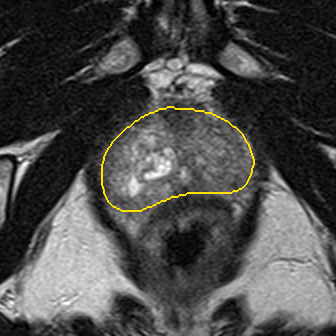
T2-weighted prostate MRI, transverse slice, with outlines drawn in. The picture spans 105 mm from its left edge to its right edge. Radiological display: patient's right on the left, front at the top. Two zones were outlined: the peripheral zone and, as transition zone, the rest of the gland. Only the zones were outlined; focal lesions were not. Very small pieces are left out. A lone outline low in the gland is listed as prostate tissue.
Outlined in yellow: prostate tissue.
This slice is at the apex.